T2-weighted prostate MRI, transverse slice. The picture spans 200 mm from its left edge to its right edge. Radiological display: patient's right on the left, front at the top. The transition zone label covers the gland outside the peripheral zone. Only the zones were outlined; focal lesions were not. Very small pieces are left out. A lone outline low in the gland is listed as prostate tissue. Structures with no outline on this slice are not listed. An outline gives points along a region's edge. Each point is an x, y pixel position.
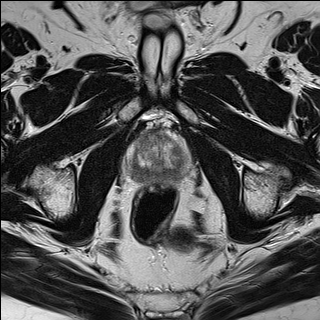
- Peripheral zone: outline 171,133 175,133 182,137 190,147 192,164 189,172 176,182 167,184 148,184 135,178 128,170 125,161 130,145 136,141 137,143 134,153 134,161 136,167 142,174 147,177 150,176 166,177 172,175 178,170 183,159 183,151 178,141.
- Position of the transition zone (TZ): outline 154,132 173,135 183,147 183,163 171,177 146,178 135,168 136,142.
- On this slice the prostate is 42 mm wide and 32 mm front to back.
- The transition zone makes up about 65% of the gland's cross-section.